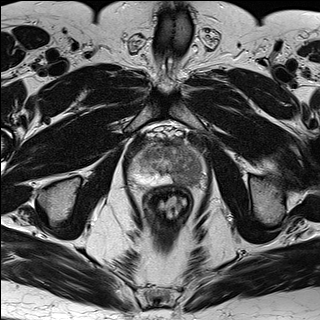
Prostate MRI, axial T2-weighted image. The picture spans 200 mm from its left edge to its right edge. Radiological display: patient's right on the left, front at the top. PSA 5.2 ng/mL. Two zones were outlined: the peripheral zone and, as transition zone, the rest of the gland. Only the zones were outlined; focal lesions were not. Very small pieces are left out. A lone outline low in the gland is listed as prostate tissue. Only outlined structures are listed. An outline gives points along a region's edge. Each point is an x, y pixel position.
Findings: Peripheral zone (PZ): outline 153,142 142,158 142,163 147,169 167,173 181,171 187,163 187,156 179,144 185,143 199,154 204,163 205,173 200,182 192,186 162,186 150,189 133,186 127,177 128,166 135,155 147,143. Transition zone: outline 165,141 179,144 186,153 187,164 182,171 155,172 143,166 142,157 149,147 154,142. The gland measures 49 mm transverse by 30 mm anteroposterior on this slice. About 40% of the gland's area here is transition zone.